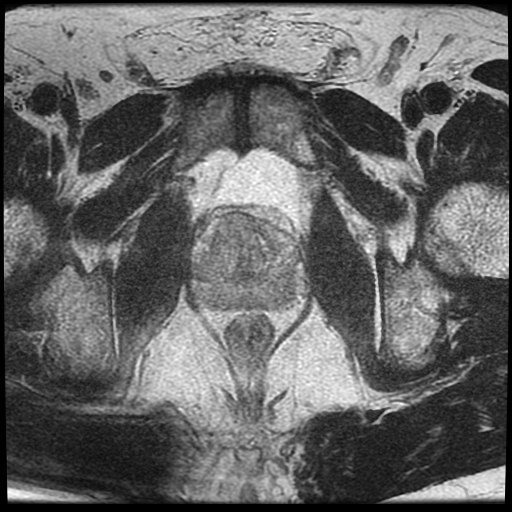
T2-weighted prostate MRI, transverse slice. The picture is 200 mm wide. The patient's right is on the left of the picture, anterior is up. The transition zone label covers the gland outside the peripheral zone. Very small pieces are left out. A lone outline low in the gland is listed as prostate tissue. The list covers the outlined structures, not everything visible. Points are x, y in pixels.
This slice is at the mid-gland. Peripheral zone: (283, 287). Position of the transition zone (TZ): (242, 254). On this slice the prostate is 45 mm wide and 39 mm front to back. The transition zone makes up about 40% of the gland's cross-section.